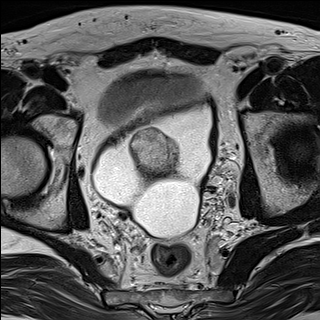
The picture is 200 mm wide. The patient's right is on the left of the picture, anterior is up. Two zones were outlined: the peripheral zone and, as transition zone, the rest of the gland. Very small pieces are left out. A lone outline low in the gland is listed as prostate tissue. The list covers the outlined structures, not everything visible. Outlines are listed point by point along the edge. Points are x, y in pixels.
- T2-weighted prostate MRI, transverse slice.
- Level: base.
- The transition zone (TZ) is at outline 148,128 160,130 177,146 178,159 165,172 145,170 131,152 132,139.